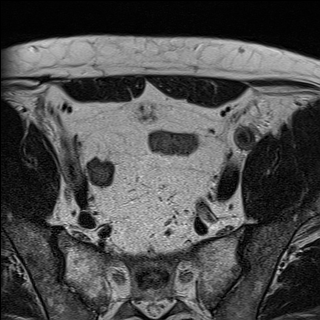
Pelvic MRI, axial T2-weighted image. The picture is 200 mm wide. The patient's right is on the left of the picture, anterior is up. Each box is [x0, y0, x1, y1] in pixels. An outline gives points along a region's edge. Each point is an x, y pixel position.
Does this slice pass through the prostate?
This slice does not pass through the prostate. The slice lies above the base of the gland.